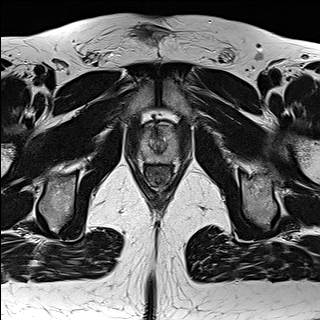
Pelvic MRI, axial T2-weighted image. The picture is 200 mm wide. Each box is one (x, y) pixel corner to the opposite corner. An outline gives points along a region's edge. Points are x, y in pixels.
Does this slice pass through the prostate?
Yes.
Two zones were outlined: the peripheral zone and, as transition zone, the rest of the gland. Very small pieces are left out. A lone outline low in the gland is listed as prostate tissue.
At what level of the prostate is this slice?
Apex.
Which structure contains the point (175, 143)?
The peripheral zone (PZ).
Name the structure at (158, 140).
The transition zone (TZ).